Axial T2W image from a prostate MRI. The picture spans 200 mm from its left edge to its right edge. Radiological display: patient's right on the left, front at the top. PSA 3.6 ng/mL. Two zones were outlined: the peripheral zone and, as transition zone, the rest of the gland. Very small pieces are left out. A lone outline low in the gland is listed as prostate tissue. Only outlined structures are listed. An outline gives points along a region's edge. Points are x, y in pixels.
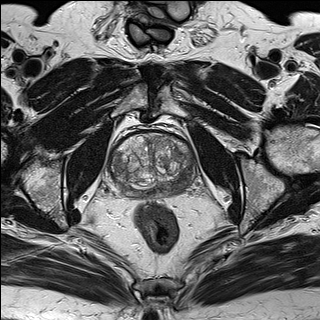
- The slice passes through the prostate at the mid-gland.
- Position of the peripheral zone (PZ): outline 191,154 196,162 196,172 194,177 184,192 165,200 143,201 125,199 112,191 106,179 106,169 111,161 111,169 114,175 124,185 136,189 162,188 175,183 187,173 191,163.
- Position of the transition zone: outline 145,132 170,134 188,146 190,168 176,183 158,189 135,189 123,185 114,176 111,161 117,148 128,137.